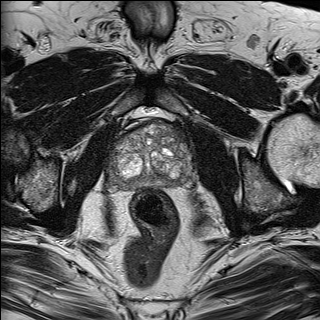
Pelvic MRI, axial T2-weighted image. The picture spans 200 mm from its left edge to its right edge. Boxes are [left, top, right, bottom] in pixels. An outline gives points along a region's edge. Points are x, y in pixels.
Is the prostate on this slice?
Yes.
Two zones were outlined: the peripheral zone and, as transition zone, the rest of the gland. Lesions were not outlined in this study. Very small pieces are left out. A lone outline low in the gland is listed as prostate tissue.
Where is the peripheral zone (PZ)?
(150, 180).
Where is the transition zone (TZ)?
(157, 149).